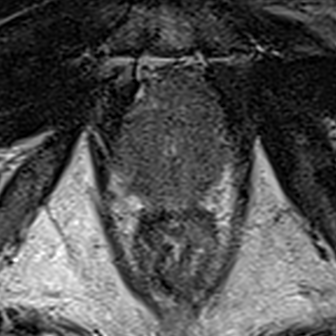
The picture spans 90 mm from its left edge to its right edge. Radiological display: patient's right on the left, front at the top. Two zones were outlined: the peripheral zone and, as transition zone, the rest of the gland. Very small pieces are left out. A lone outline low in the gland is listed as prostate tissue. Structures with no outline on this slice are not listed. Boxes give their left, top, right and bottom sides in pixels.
Axial T2W image from a prostate MRI. The slice passes through the prostate at the apex. Outlined prostate tissue: box left=121, top=75, right=226, bottom=196.